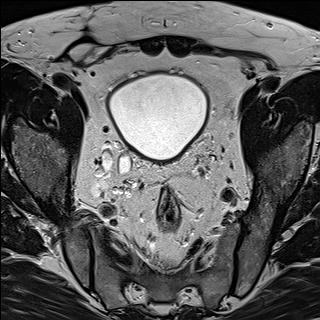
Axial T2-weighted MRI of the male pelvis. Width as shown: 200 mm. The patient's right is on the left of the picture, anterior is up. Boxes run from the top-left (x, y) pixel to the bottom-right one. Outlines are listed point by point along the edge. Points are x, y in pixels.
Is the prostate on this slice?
No. The slice is superior to the prostate base.